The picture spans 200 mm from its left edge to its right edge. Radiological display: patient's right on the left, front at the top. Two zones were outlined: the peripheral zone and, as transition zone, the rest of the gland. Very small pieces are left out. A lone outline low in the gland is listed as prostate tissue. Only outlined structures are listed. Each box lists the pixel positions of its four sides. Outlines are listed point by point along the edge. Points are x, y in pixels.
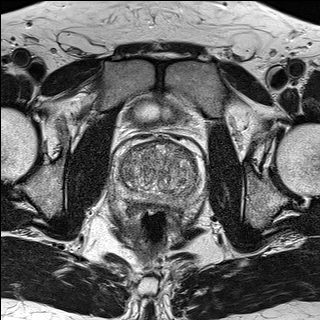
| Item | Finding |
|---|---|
| Study | Prostate MRI, axial T2-weighted image |
| Level | mid-gland |
| Peripheral zone (PZ) | outline (129, 150) (136, 150) (131, 153) (126, 158) (121, 168) (121, 173) (125, 182) (130, 187) (139, 190) (146, 191) (157, 190) (161, 192) (169, 192) (174, 194) (181, 194) (194, 184) (196, 180) (197, 165) (195, 161) (189, 155) (195, 155) (199, 157) (205, 165) (205, 181) (199, 197) (195, 201) (185, 206) (171, 206) (160, 204) (149, 200) (131, 199) (121, 194) (115, 186) (113, 179) (113, 169) (121, 156) |
| Transition zone (TZ) | box left=121, top=144, right=197, bottom=194 |
| Gland size | 58 x 39 mm (transverse x anteroposterior) |